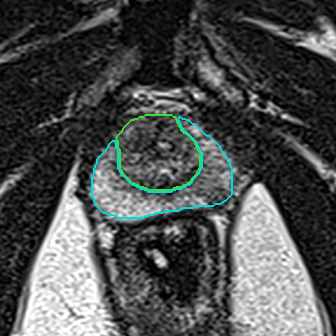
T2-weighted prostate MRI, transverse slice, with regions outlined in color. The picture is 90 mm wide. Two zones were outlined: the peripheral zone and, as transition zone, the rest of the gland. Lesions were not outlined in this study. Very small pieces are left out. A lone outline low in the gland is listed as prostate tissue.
Outlines: Cyan: the peripheral zone (PZ). Green: the transition zone (TZ).
This slice is at the apex. The peripheral zone is hyperintense to the transition zone.